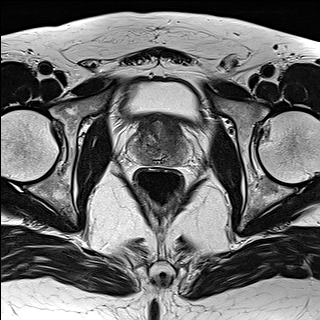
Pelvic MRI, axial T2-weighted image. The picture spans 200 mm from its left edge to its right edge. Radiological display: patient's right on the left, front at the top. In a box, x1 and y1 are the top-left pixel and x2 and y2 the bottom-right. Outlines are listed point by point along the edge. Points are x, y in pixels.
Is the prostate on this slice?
Yes.
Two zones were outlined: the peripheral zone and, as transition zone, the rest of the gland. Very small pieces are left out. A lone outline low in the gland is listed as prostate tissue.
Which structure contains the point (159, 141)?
The transition zone.
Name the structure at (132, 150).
The peripheral zone (PZ).